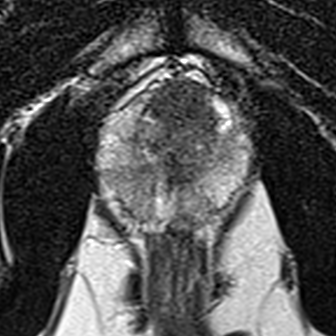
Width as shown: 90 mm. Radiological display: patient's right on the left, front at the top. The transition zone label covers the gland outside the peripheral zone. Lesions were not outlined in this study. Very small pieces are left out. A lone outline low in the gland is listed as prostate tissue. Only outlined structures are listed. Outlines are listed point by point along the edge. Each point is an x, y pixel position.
- Prostate MRI, axial T2-weighted image.
- Peripheral zone: outline 155,88 144,106 142,140 151,160 169,176 194,176 212,155 216,119 207,92 228,102 249,132 249,164 237,187 183,220 149,220 129,211 112,197 100,173 109,130 135,97.
- Transition zone: outline 168,82 197,84 215,109 215,150 195,177 163,175 141,141 143,105.
- About 35% of the gland's area here is transition zone.
- The peripheral zone has higher T2 signal than the transition zone.